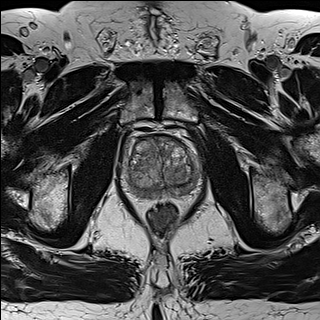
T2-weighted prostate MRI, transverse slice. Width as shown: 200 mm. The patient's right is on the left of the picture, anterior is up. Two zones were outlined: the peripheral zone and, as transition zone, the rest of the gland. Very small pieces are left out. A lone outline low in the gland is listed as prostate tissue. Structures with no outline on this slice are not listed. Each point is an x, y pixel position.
The peripheral zone (PZ) is at (158, 193). The transition zone (TZ) is at (157, 161). The gland measures 48 mm transverse by 40 mm anteroposterior on this slice. The transition zone makes up about 80% of the gland's cross-section.